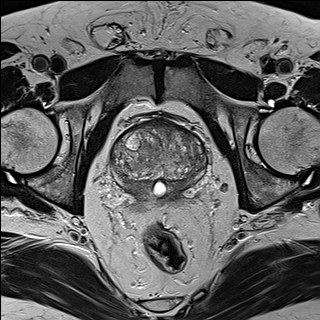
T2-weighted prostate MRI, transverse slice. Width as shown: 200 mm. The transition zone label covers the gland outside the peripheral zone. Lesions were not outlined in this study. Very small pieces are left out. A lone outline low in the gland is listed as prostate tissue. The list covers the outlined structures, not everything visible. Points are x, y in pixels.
Findings: The slice passes through the prostate at the mid-gland. Position of the peripheral zone (PZ): (143, 190). Position of the transition zone: (158, 150). On this slice the prostate is 60 mm wide and 49 mm front to back.